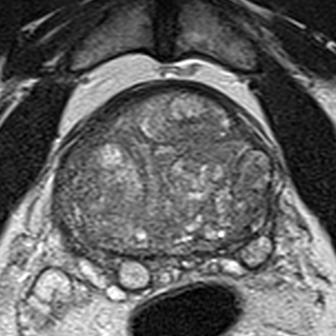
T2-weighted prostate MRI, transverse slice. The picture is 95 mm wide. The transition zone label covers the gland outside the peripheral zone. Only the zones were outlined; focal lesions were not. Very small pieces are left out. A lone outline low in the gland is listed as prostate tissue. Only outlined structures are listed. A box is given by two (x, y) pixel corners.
Transition zone: box (56, 84)-(278, 259).